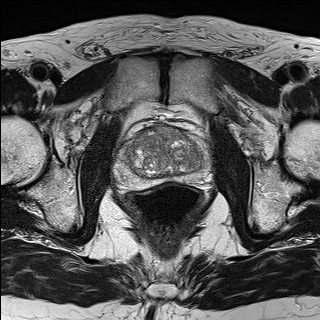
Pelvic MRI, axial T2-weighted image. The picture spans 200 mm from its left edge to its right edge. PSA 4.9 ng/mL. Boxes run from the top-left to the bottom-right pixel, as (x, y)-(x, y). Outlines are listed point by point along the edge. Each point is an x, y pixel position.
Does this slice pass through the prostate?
Yes.
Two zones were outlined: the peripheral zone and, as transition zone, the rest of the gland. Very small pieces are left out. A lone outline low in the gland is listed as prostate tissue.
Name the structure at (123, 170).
The peripheral zone.
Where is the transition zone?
(158, 151).